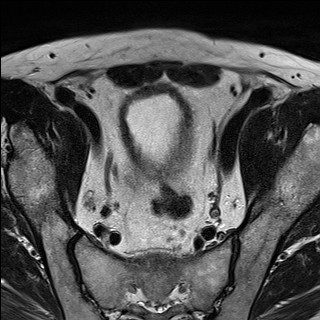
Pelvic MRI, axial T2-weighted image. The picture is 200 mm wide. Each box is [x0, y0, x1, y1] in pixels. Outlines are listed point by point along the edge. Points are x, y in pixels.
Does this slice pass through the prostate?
No. The slice lies above the base of the gland.